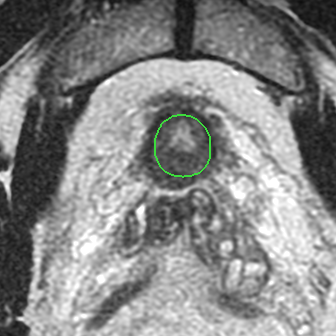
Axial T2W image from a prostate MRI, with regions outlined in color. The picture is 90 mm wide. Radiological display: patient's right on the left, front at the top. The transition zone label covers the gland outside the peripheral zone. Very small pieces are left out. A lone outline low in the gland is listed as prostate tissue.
Outlines: The green line outlines the transition zone.
Level: base.